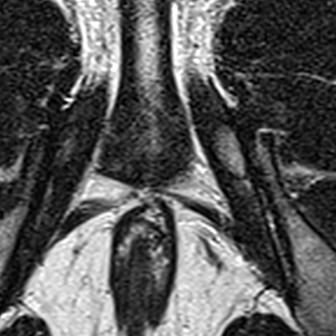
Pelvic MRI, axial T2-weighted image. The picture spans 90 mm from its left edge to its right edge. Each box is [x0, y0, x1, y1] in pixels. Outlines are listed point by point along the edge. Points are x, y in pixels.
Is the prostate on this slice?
No. The slice is inferior to the prostate apex.